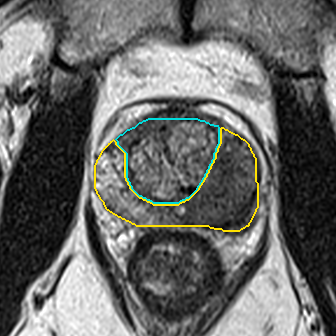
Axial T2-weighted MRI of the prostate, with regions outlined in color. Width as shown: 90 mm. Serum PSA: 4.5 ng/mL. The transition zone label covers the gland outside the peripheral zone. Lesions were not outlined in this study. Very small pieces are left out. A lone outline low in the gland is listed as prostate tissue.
Yellow: the peripheral zone (PZ). Cyan: the transition zone (TZ).
Level: mid-gland. About 45% of the gland's area here is transition zone.